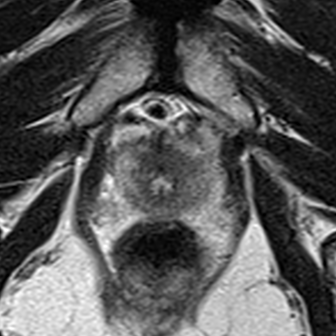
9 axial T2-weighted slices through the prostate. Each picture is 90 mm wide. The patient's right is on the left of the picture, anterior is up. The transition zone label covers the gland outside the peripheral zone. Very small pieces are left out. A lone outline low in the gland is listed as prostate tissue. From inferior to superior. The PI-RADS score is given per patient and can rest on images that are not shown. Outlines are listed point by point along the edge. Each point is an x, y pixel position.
Picture 1, apex. Peripheral zone (PZ): outline 171,140 188,140 206,156 209,161 209,189 202,201 186,215 164,218 134,204 120,190 111,176 111,161 120,149 146,142 138,169 140,188 151,199 160,202 171,199 188,182 191,172 188,157.
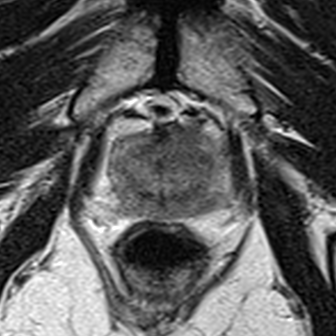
Picture 2, apex. Peripheral zone (PZ): outline 162,124 205,132 217,153 220,194 199,217 136,214 109,183 114,142, with a gap at outline 150,141 196,144 207,170 203,188 167,205 132,191 121,176 123,157.
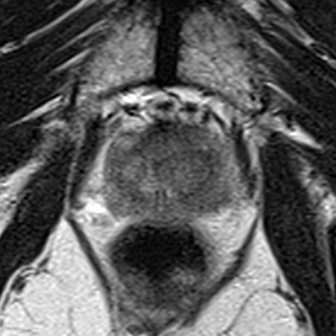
Picture 3, mid-gland. Peripheral zone (PZ): outline 157,123 200,127 223,147 228,192 213,209 122,216 107,203 100,183 107,149, with a gap at outline 155,132 181,132 210,157 212,178 202,193 155,203 139,203 123,192 121,161.
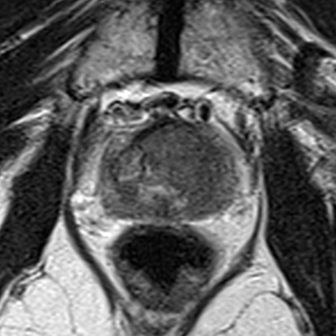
Picture 4, mid-gland. Peripheral zone (PZ): outline 190,124 220,133 229,142 236,158 236,194 231,204 220,215 208,220 176,220 156,215 145,215 132,220 113,217 101,202 101,181 108,152 120,138 129,133 137,133 138,137 120,152 111,168 113,189 123,199 147,204 188,204 203,199 213,189 220,170 218,151 208,138.
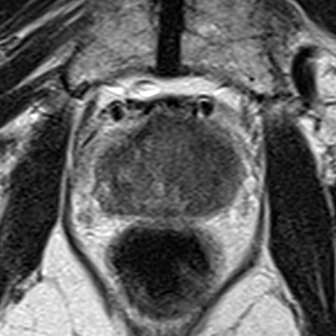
Picture 5, mid-gland. Position of the peripheral zone (PZ): outline 186,117 199,119 210,126 238,156 241,161 241,182 236,192 222,206 208,213 109,213 97,199 97,168 102,158 121,145 115,160 115,179 118,187 127,195 139,199 186,197 205,192 216,184 220,175 216,149 202,139 202,135.
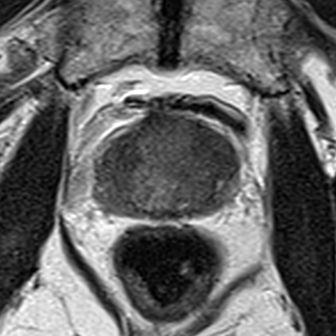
Picture 6, mid-gland. Position of the peripheral zone (PZ): outline 107,150 108,165 117,190 133,204 151,213 177,213 201,201 229,178 238,159 239,183 234,196 226,204 199,218 132,218 106,206 97,194 95,167.
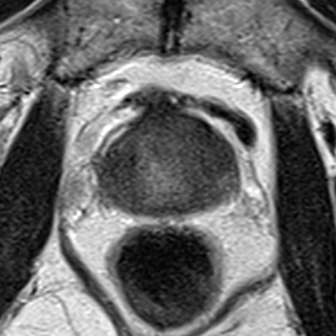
Picture 7, base. Transition zone: outline 154,114 192,116 226,140 238,183 221,207 138,216 103,191 97,168 107,149.
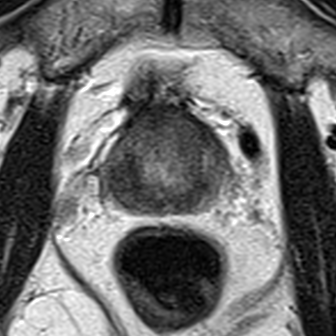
Picture 8, base. Transition zone: outline 153,108 184,110 218,138 227,178 205,208 136,215 106,190 111,151.
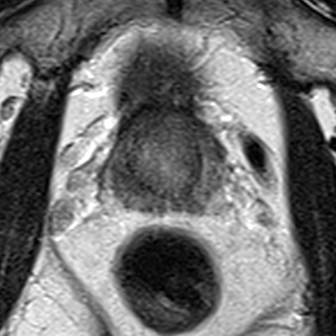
Picture 9, base. The transition zone is at outline 156,110 196,123 217,151 220,180 197,213 144,213 111,187 119,135.
Largest cross-section: about 39 x 28 mm (transverse x anteroposterior). About 75% of the outlined gland is transition zone. PI-RADS category: 4, clinically significant cancer likely.